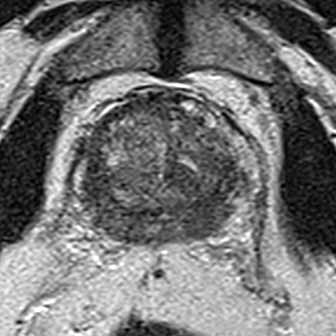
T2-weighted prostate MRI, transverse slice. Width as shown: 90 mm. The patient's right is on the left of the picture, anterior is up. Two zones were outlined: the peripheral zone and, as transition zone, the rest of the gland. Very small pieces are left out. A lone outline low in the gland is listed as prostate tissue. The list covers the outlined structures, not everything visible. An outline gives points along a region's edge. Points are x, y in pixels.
- This slice is at the mid-gland.
- Peripheral zone: outline 202,119 222,128 239,155 241,197 226,223 204,239 146,244 113,239 89,219 73,190 73,173 87,140 99,155 108,196 129,214 167,214 195,207 209,198 224,180 227,164.
- Position of the transition zone (TZ): outline 134,100 175,103 202,118 229,163 211,199 154,218 112,205 90,137.
- On this slice the prostate is 45 mm wide and 38 mm front to back.
- About 60% of the gland's area here is transition zone.